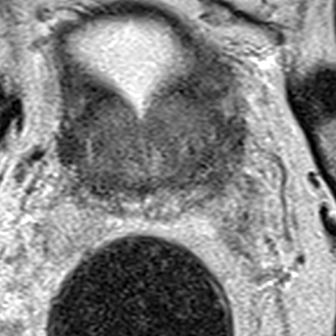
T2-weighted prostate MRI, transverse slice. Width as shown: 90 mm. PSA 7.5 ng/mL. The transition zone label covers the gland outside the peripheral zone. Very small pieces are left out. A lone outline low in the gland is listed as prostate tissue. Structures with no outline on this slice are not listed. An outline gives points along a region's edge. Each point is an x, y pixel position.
- This slice is at the base.
- Position of the transition zone: outline (166, 99) (207, 117) (213, 140) (200, 172) (142, 199) (93, 188) (73, 155) (89, 112) (122, 102) (142, 115).